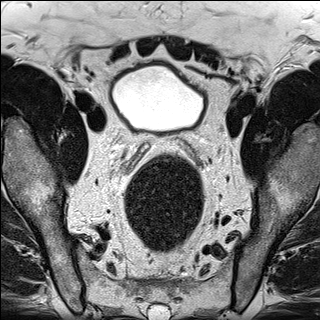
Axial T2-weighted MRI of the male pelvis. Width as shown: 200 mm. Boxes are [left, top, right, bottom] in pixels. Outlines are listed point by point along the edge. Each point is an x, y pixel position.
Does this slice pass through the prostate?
This slice does not pass through the prostate. The slice lies above the base of the gland.